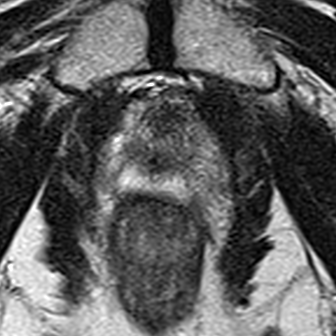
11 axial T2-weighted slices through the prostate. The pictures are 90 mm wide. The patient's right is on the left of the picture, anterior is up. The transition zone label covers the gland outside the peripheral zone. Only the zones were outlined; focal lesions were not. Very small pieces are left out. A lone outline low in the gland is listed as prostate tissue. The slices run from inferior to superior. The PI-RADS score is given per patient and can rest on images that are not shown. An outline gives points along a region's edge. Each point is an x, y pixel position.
Picture 1, apex. Peripheral zone (PZ): outline 148,98 195,110 214,137 212,178 186,200 133,193 110,168 122,114, with a gap at outline 161,108 179,113 190,126 193,144 181,157 155,157 137,144 139,122.
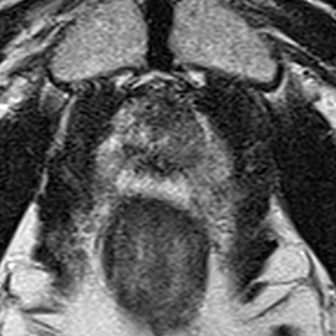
Picture 2, apex. The peripheral zone (PZ) is at outline 143,98 165,103 145,109 133,121 126,140 129,148 149,165 179,168 188,165 201,149 196,120 176,105 203,112 217,126 224,142 224,165 205,193 182,203 157,203 129,191 115,179 108,163 110,129 127,105.
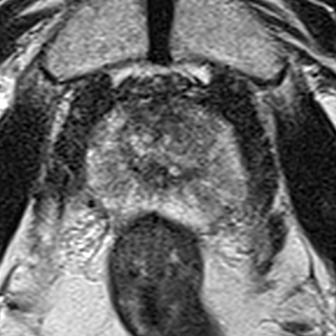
Picture 3, apex. The peripheral zone (PZ) is at outline 151,94 195,101 232,126 244,152 244,190 229,215 181,225 120,213 93,191 90,136 113,106, with a gap at outline 149,101 174,101 202,118 207,154 191,173 157,176 126,154 125,120.
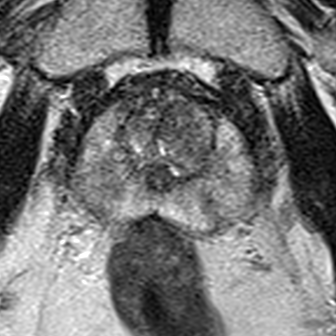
Picture 4, mid-gland. Position of the peripheral zone (PZ): outline 145,84 164,87 140,95 122,111 124,150 144,170 191,175 210,155 213,131 188,96 214,107 240,130 255,161 250,199 235,219 215,228 178,226 160,217 120,219 85,196 77,177 84,136 105,110.
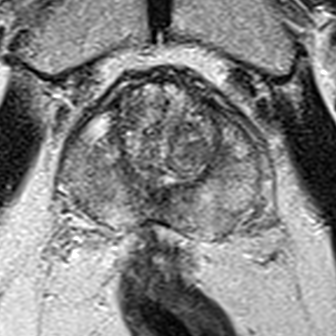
Picture 5, mid-gland. The peripheral zone (PZ) is at outline 185,86 215,98 245,128 257,152 259,184 247,217 226,233 183,235 158,224 113,228 85,214 66,181 68,147 77,129 127,89 117,109 117,129 134,169 168,184 187,184 206,173 217,155 217,125.
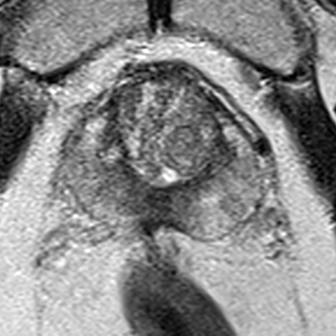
Picture 6, mid-gland. Position of the peripheral zone (PZ): outline 124,86 115,111 119,141 127,162 151,184 190,184 217,162 222,130 204,91 245,128 262,163 262,182 252,209 236,228 194,235 166,221 115,224 96,216 75,193 68,176 75,133 101,98.
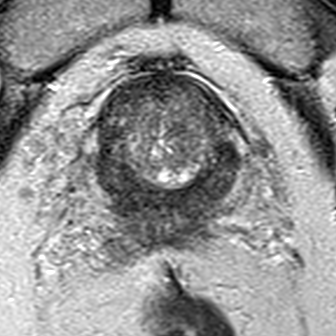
Picture 7, mid-gland. Peripheral zone (PZ): outline 138,77 153,80 131,88 117,99 110,131 122,162 146,181 158,186 183,186 215,163 222,142 220,120 200,86 222,108 238,140 238,165 224,195 205,214 177,226 150,226 126,216 108,200 96,176 96,126 101,112 122,84.
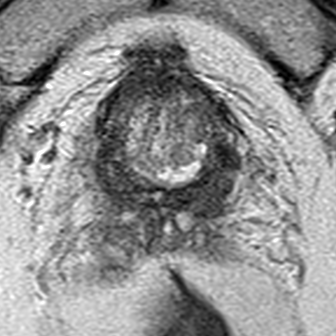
Picture 8, mid-gland. The peripheral zone (PZ) is at outline 154,72 204,82 238,143 228,192 194,212 123,202 99,163 110,98, with a gap at outline 157,82 192,84 219,119 214,164 177,188 133,173 110,135 115,104.
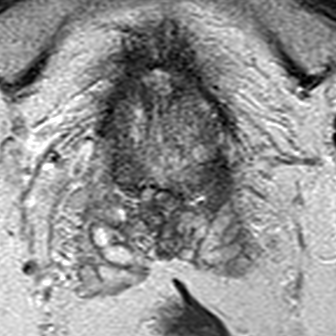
Picture 9, base. The peripheral zone (PZ) is at outline 136,82 192,86 221,105 229,154 213,180 164,191 119,169 101,117, with a gap at outline 177,92 209,104 217,146 197,173 155,181 126,155 115,117 136,97.
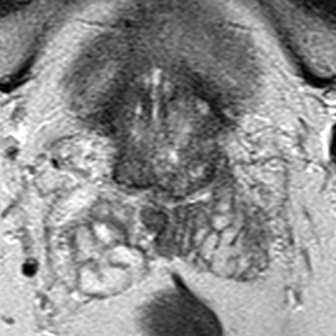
Picture 10, base. Peripheral zone (PZ): outline 179,90 206,97 221,123 211,178 186,192 133,180 114,130 124,101, with a gap at outline 176,99 196,99 206,107 209,134 188,162 161,169 128,144 121,117 134,106 158,108.
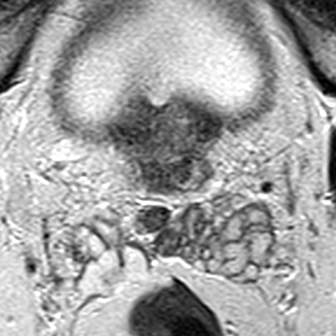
Picture 11, base. Position of the transition zone: outline 171,106 188,108 200,130 184,157 162,159 151,151 146,134 151,119.
Largest cross-section: about 52 x 43 mm (transverse x anteroposterior). About 45% of the outlined gland is transition zone. PI-RADS 3: equivocal for clinically significant cancer.